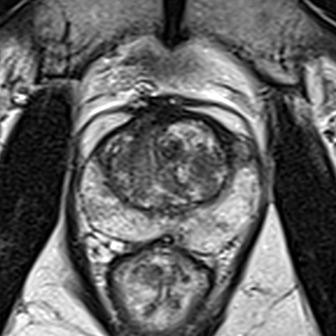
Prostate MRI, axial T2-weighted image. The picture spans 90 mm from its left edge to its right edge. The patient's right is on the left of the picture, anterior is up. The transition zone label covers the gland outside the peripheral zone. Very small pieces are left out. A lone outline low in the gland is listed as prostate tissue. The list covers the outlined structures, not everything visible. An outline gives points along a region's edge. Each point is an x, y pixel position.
Findings: The slice passes through the prostate at the mid-gland. Position of the peripheral zone (PZ): outline 209,122 226,129 252,155 257,170 254,213 237,239 211,249 195,248 172,236 120,241 91,224 82,201 82,181 97,153 115,193 131,204 183,206 215,197 226,181 229,157 222,138. Position of the transition zone (TZ): outline 154,111 199,115 223,136 231,172 217,199 141,208 114,195 96,151. The gland measures 47 mm transverse by 37 mm anteroposterior on this slice. The peripheral zone has higher T2 signal than the transition zone.